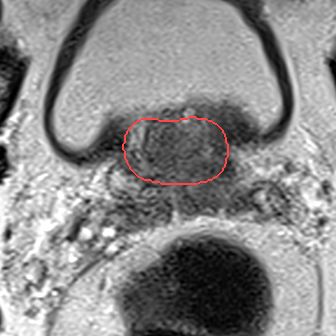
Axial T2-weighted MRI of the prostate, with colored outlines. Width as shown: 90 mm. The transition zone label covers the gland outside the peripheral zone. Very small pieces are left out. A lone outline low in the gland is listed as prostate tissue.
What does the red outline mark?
The transition zone (TZ).
Level: base.